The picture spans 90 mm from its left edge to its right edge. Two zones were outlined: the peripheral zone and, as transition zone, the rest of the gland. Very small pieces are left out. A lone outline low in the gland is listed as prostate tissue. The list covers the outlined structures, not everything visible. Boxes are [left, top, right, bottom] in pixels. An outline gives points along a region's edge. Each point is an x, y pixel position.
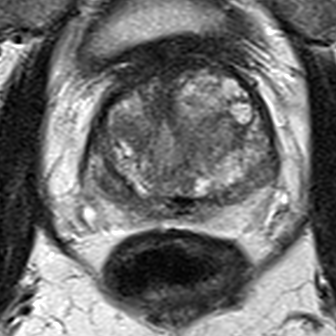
{"study": "Axial T2-weighted MRI of the prostate", "level": "mid-gland", "peripheral zone": "outline 100,134 105,164 127,186 143,194 176,201 212,201 227,196 254,176 267,152 273,159 273,188 257,218 226,238 218,240 188,229 122,231 101,215 86,187 89,152", "transition zone (TZ)": "box [99, 63, 268, 201]", "gland size": "50 x 48 mm (transverse x anteroposterior)"}